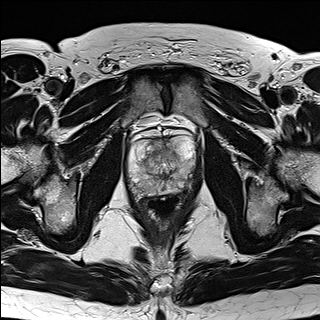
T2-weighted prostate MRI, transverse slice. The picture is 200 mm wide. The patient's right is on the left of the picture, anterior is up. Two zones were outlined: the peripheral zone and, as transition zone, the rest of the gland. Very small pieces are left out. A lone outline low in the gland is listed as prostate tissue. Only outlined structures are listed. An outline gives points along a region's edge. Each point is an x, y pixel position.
The slice passes through the prostate at the apex. The peripheral zone (PZ) is at outline (176, 136) (188, 136) (193, 139) (196, 156) (191, 175) (179, 189) (171, 192) (147, 193) (130, 175) (128, 153) (133, 142) (146, 137) (153, 140) (154, 150) (146, 165) (154, 174) (169, 174) (177, 167) (179, 160) (169, 149) (165, 138). Transition zone (TZ): outline (164, 138) (169, 148) (178, 156) (179, 164) (170, 174) (153, 174) (147, 168) (146, 161) (154, 149) (153, 139). The transition zone makes up about 25% of the gland's cross-section. The peripheral zone has higher T2 signal than the transition zone.